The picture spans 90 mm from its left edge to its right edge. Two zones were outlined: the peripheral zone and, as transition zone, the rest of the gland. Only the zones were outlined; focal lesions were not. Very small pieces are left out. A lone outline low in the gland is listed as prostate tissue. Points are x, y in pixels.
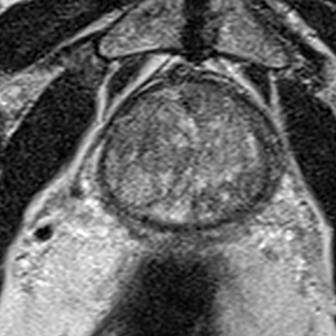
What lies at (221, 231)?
The peripheral zone.
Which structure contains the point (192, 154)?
The transition zone (TZ).
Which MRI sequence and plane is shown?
Axial T2W image from a prostate MRI.